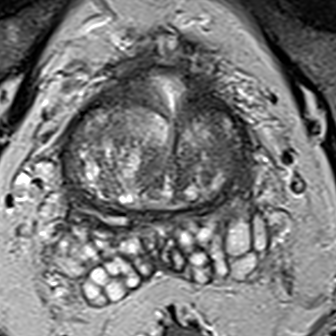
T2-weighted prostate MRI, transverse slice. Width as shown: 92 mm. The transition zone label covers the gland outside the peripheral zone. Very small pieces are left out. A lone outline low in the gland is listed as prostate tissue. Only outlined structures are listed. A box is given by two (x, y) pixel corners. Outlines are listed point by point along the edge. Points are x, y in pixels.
- The slice passes through the prostate at the base.
- Peripheral zone: outline (239, 172) (238, 191) (224, 205) (199, 216) (175, 216) (153, 223) (129, 223) (100, 212) (76, 196) (71, 185) (77, 182) (98, 205) (119, 212) (174, 212) (196, 207) (218, 196).
- Transition zone (TZ): box (64, 88)-(240, 214).
- On this slice the prostate is 48 mm wide and 37 mm front to back.
- About 90% of the gland's area here is transition zone.